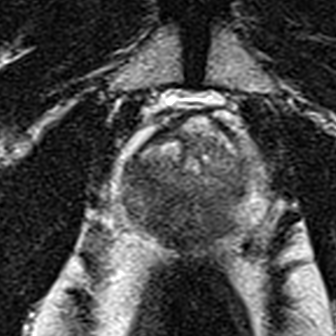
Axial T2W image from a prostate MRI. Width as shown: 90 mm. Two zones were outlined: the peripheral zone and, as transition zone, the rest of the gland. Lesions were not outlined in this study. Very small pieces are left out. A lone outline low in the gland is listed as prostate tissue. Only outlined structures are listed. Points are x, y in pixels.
- This slice is at the mid-gland.
- Position of the peripheral zone (PZ): (175, 227).
- The transition zone (TZ) is at (196, 160).
- The gland measures 44 mm transverse by 38 mm anteroposterior on this slice.